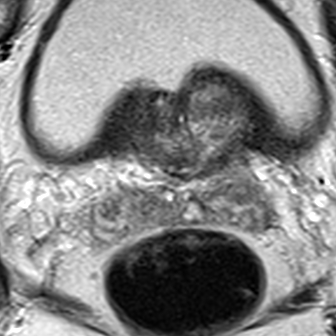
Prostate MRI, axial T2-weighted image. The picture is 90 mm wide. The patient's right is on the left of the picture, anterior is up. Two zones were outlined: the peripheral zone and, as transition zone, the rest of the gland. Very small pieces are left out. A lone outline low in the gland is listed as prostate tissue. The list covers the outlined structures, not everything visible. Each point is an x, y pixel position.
Level: base. Position of the transition zone: (189, 129).